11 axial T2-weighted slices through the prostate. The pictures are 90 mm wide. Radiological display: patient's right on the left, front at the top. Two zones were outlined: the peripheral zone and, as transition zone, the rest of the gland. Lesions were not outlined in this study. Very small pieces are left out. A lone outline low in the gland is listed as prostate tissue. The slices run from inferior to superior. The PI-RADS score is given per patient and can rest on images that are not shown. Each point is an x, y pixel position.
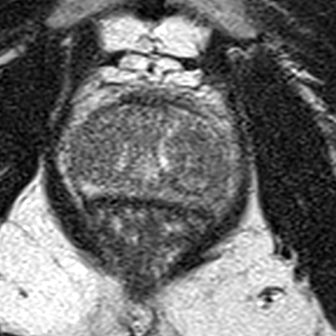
Picture 1, apex. Position of the transition zone: (135, 143).
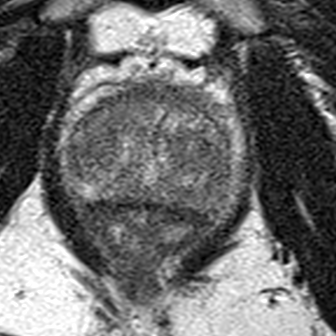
Picture 2, mid-gland. Transition zone: (143, 141).
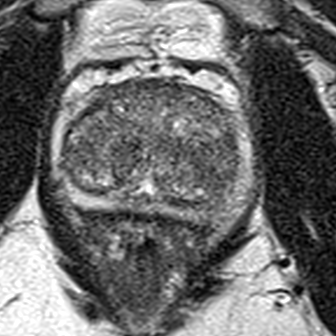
Picture 3, mid-gland. The transition zone is at (166, 145).
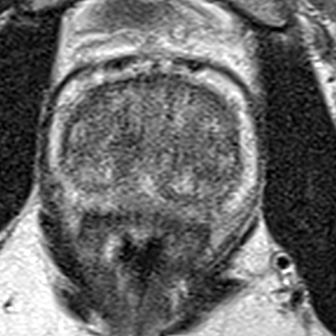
Picture 4, mid-gland. Transition zone: (172, 139).
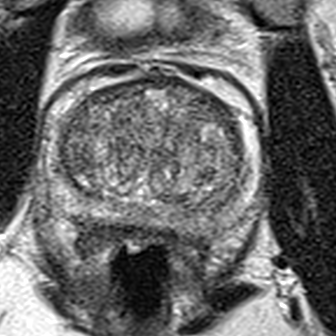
Picture 5, mid-gland. Position of the transition zone: (155, 141).
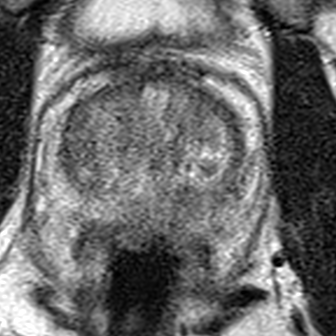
Picture 6, mid-gland. The transition zone is at (150, 138).
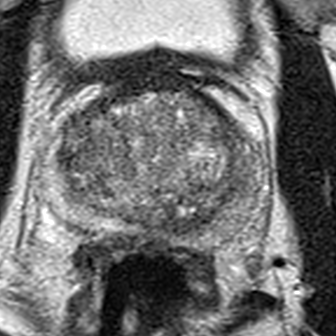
Picture 7, mid-gland. The transition zone is at (163, 157).
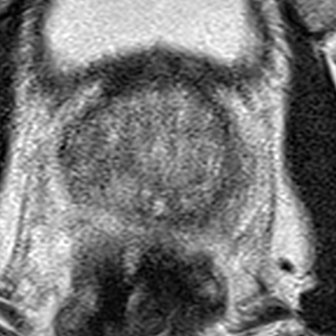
Picture 8, mid-gland. The transition zone is at (163, 152).
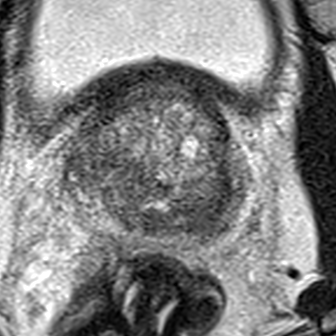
Picture 9, base. Position of the transition zone: (163, 167).
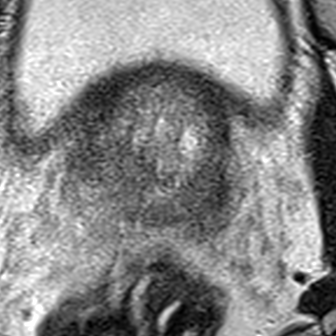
Picture 10, base. Transition zone: (152, 161).
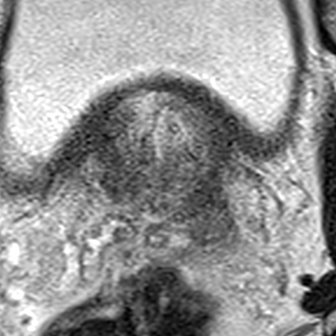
Picture 11, base. The transition zone is at (162, 135).
{"gland": "58 x 41 mm (transverse x anteroposterior) at its widest", "transition zone": "about 75% of the outlined gland", "PI-RADS": "2 (clinically significant cancer unlikely)"}